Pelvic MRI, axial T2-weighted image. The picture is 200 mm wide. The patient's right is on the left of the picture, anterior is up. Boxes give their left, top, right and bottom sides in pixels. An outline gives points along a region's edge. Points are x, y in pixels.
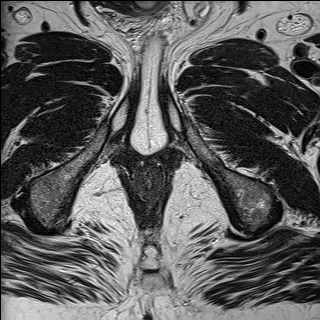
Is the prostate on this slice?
The prostate is not on this slice. The slice is inferior to the prostate apex.